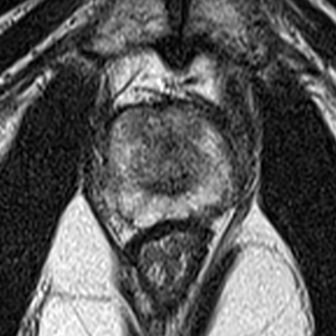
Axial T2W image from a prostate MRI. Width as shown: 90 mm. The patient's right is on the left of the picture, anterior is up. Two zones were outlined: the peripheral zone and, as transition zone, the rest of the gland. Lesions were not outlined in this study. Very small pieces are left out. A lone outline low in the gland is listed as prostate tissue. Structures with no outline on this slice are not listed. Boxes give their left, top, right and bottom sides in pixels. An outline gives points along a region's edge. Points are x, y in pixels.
Peripheral zone (PZ): outline (189, 103) (209, 113) (230, 143) (235, 157) (233, 191) (220, 206) (206, 213) (137, 224) (123, 214) (109, 177) (109, 135) (114, 122) (124, 110) (142, 105) (146, 126) (132, 152) (135, 179) (145, 189) (172, 192) (185, 187) (202, 167) (202, 151) (186, 106). Position of the transition zone (TZ): box left=132, top=103, right=202, bottom=192. The gland measures 34 mm transverse by 33 mm anteroposterior on this slice. The peripheral zone has higher T2 signal than the transition zone.